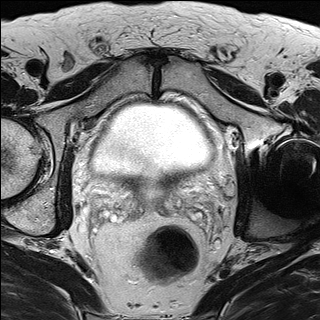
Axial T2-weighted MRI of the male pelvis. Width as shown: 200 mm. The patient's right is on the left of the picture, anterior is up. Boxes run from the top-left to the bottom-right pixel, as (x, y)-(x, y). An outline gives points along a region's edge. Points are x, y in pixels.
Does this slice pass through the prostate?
This slice does not pass through the prostate. The slice is superior to the prostate base.